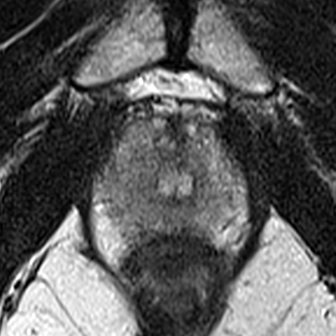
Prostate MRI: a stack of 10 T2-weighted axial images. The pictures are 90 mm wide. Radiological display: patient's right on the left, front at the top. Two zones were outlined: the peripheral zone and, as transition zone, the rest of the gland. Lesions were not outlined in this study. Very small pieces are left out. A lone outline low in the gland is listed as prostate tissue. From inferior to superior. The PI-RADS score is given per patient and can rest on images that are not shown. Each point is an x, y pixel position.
Picture 1, apex. Transition zone: (171, 165).
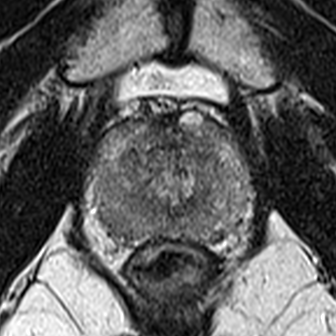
Picture 2, apex. Position of the transition zone: (169, 163).
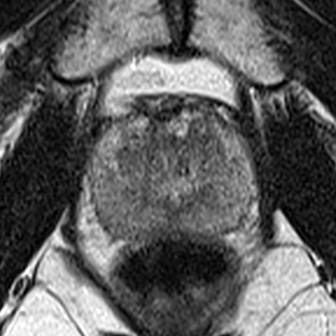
Picture 3, mid-gland. Transition zone: (174, 159).
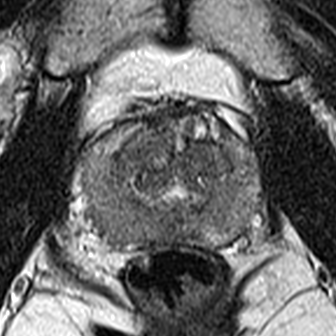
Picture 4, mid-gland. The transition zone is at (177, 156).
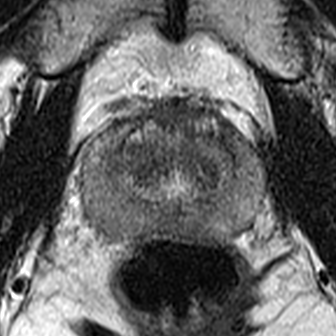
Picture 5, mid-gland. Transition zone: (172, 153).
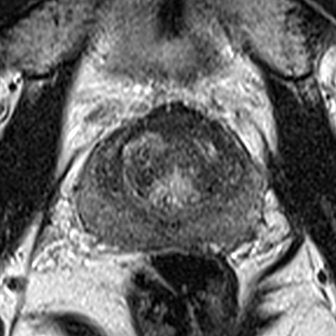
Picture 6, mid-gland. Transition zone: (173, 159).
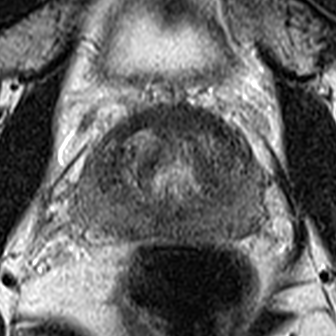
Picture 7, mid-gland. The transition zone is at (174, 160).
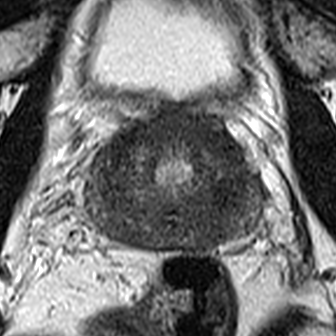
Picture 8, base. Position of the transition zone: (175, 165).
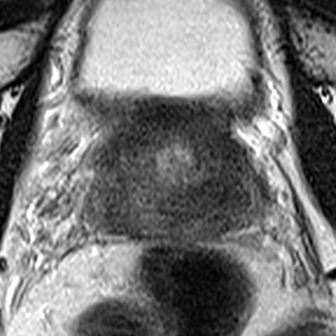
Picture 9, base. Transition zone: (177, 168).
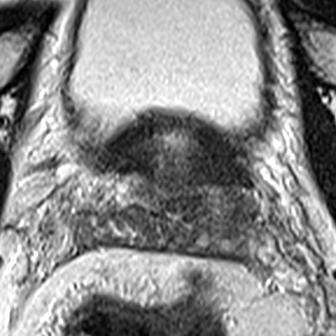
Picture 10, base. The transition zone is at (170, 147).
Summary: Largest cross-section: about 51 x 38 mm (transverse x anteroposterior). About 55% of the outlined gland is transition zone. The peripheral zone accounts for about 45% of the outlined gland volume. PI-RADS category: 1, clinically significant cancer highly unlikely.